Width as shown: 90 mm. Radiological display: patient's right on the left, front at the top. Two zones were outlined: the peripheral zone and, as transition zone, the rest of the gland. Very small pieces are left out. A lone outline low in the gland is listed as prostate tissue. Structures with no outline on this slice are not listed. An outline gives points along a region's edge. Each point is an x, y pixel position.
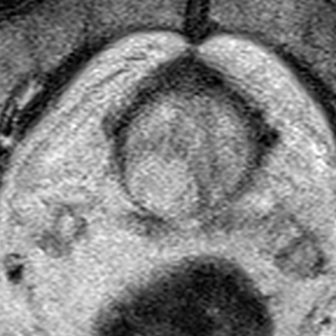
T2-weighted prostate MRI, transverse slice. Position of the transition zone (TZ): outline 176,79 220,86 259,138 252,179 195,221 157,221 120,177 120,122.